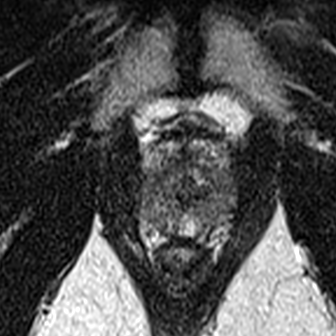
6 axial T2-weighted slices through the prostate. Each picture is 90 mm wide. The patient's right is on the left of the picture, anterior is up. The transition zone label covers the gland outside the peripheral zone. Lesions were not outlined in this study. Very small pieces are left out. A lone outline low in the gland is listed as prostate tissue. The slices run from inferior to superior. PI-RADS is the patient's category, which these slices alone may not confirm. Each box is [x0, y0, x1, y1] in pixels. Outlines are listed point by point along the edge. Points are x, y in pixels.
Picture 1, apex. Position of the peripheral zone: box [142, 155, 235, 237].
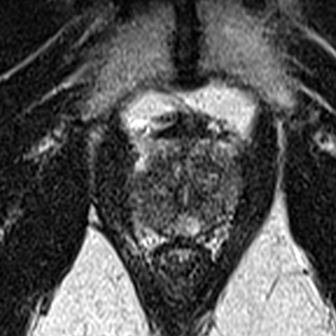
Picture 2, apex. Position of the peripheral zone: outline 154,146 180,147 165,153 154,168 156,191 165,202 176,207 197,206 211,199 219,189 221,166 217,157 204,147 216,146 228,153 238,168 238,198 231,210 212,227 185,238 166,237 140,220 130,203 130,182 135,163.
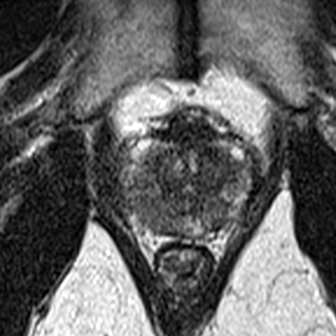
Picture 3, mid-gland. The peripheral zone is at outline 211,144 235,144 252,161 252,180 240,204 205,232 166,232 145,223 126,199 129,164 152,146 170,146 154,166 154,189 161,201 174,209 194,209 211,199 224,181 224,162.
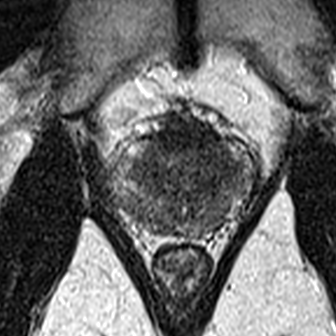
Picture 4, mid-gland. The peripheral zone is at outline 138,139 147,140 140,157 142,184 165,204 189,202 210,188 217,174 215,147 221,142 240,151 247,172 245,184 235,206 214,230 191,237 133,223 121,206 117,186 124,153.
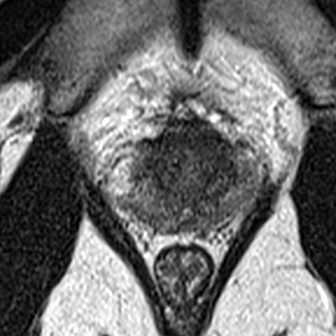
Picture 5. Position of the peripheral zone: outline 134,141 140,143 142,179 148,188 169,200 208,200 220,195 231,179 228,147 237,146 249,167 238,203 209,228 173,232 145,225 114,199 110,185 117,155.
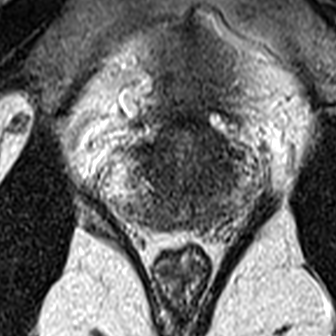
Picture 6. Position of the peripheral zone: outline 231,152 242,169 242,197 219,225 207,230 173,235 140,227 126,216 112,194 112,167 130,152 154,186 181,195 210,195 220,190 231,174.
{"gland": "35 x 29 mm (transverse x anteroposterior) at its widest", "transition zone": "about 40% of the outlined gland", "peripheral zone": "about 60% of the outlined gland", "PI-RADS": "1 (clinically significant cancer highly unlikely)"}